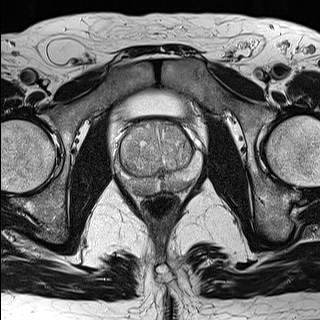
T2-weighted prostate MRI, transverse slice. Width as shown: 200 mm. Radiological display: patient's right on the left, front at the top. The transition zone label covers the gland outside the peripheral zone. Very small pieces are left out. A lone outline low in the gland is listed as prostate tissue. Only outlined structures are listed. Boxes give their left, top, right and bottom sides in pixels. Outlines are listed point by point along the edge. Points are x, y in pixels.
Findings: The slice passes through the prostate at the mid-gland. The peripheral zone (PZ) is at outline (196, 149) (202, 152) (202, 170) (194, 181) (179, 191) (164, 190) (151, 195) (138, 195) (123, 184) (115, 169) (116, 152) (124, 170) (134, 176) (148, 177) (157, 172) (174, 171) (187, 164). Position of the transition zone: box left=116, top=118, right=197, bottom=177. The transition zone makes up about 65% of the gland's cross-section.